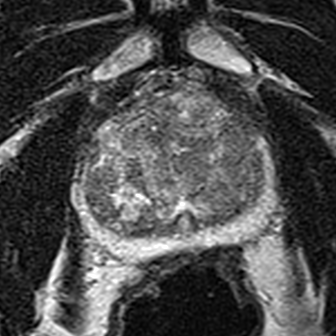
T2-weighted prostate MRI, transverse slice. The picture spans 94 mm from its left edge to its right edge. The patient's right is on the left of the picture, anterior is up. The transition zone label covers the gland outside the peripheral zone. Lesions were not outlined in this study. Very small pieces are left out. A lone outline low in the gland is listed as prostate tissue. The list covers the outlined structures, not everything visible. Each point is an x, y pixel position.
{"peripheral zone (PZ)": "(140, 250)", "transition zone (TZ)": "(174, 163)", "gland size": "58 x 48 mm (transverse x anteroposterior)", "peripheral zone signal": "hyperintense to the transition zone"}